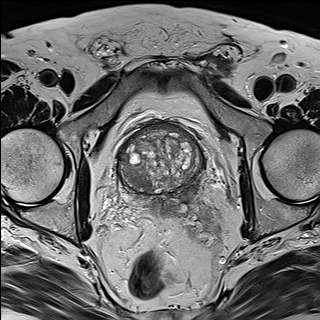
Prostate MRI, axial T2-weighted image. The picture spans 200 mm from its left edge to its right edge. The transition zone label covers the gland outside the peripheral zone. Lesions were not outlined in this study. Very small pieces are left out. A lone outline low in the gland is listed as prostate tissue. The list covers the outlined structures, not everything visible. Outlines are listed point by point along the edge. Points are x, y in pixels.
Position of the transition zone (TZ): outline (161, 122) (191, 134) (204, 154) (204, 166) (193, 181) (176, 192) (140, 193) (124, 180) (117, 165) (118, 151) (139, 130).